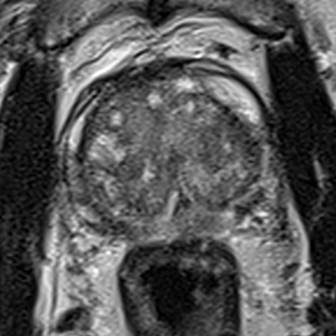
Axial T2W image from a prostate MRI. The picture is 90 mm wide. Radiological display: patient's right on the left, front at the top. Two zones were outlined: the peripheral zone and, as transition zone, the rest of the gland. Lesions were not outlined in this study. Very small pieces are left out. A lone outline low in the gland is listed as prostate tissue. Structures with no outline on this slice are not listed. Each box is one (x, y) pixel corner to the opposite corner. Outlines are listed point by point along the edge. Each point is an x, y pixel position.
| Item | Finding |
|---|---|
| Level | mid-gland |
| Peripheral zone (PZ) | outline 252,141 259,155 259,182 254,192 233,216 202,233 174,238 145,238 126,233 110,235 91,226 72,199 70,180 74,176 75,164 91,194 116,214 130,219 173,219 199,214 230,195 247,166 |
| Transition zone (TZ) | box (77, 81) to (252, 219) |
| Gland size | 51 x 42 mm (transverse x anteroposterior) |